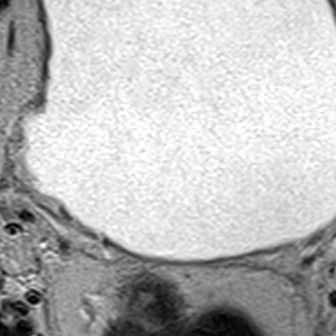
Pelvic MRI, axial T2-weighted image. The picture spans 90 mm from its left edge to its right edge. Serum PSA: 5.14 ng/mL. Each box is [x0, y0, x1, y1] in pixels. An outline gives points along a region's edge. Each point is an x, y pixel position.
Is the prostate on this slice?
This slice does not pass through the prostate. The slice is superior to the prostate base.